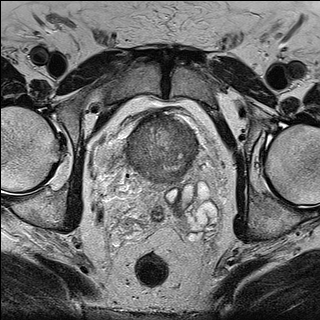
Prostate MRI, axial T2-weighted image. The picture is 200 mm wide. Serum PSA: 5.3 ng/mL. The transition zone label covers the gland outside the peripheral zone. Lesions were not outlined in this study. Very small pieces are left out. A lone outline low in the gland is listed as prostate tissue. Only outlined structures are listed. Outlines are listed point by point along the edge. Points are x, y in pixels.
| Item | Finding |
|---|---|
| Transition zone (TZ) | outline 158,114 183,122 198,142 192,165 173,182 144,176 128,155 133,130 147,117 |